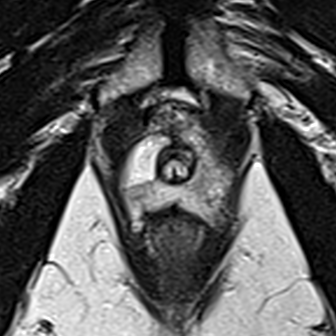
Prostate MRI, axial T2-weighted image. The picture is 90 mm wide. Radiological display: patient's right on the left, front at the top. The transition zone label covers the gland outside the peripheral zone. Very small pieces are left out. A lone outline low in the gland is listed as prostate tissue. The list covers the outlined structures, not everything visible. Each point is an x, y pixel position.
{"level": "apex", "peripheral zone (PZ)": "(140, 182)", "transition zone": "(177, 164)", "transition zone share": "about 15% of the gland's area", "peripheral zone signal": "hyperintense to the transition zone"}